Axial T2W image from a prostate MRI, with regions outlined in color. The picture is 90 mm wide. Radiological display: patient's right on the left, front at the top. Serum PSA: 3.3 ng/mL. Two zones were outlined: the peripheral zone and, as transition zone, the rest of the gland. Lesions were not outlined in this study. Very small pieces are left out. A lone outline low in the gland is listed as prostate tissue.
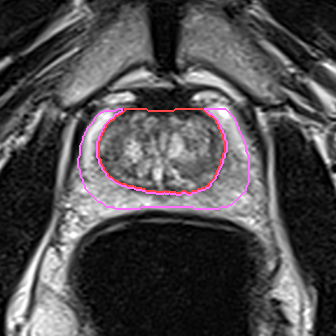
Magenta: the peripheral zone (PZ). The red line outlines the transition zone (TZ).
Level: mid-gland. The gland measures 46 mm transverse by 28 mm anteroposterior on this slice. The peripheral zone has higher T2 signal than the transition zone.